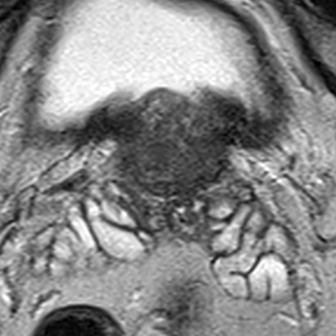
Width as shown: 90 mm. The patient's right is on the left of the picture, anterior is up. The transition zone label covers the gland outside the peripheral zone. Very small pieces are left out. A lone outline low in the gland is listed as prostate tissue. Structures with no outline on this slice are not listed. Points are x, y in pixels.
Findings: Prostate MRI, axial T2-weighted image. Level: base. Transition zone: (170, 145).